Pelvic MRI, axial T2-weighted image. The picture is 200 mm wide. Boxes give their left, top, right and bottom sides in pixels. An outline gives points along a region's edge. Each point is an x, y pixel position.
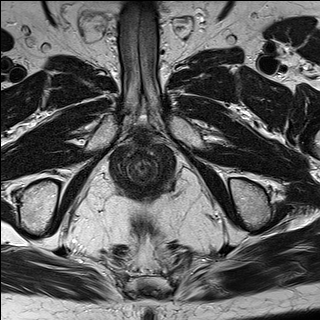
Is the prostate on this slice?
The prostate is not on this slice. The slice lies below the apex of the gland.